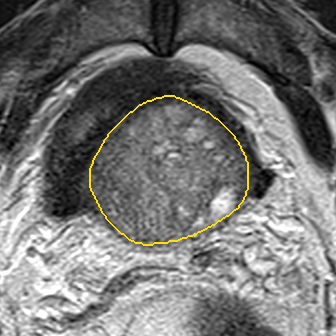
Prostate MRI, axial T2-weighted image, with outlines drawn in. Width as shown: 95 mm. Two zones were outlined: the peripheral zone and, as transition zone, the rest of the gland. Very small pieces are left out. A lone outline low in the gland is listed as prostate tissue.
Yellow: the transition zone.
The slice passes through the prostate at the base.